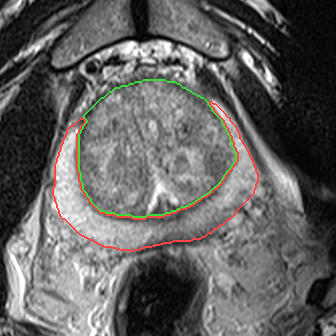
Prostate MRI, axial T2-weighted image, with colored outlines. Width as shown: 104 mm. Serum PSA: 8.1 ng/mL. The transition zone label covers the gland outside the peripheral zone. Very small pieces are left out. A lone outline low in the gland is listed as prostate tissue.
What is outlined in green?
The transition zone (TZ).
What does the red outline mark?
The peripheral zone.
On this slice the prostate is 64 mm wide and 54 mm front to back.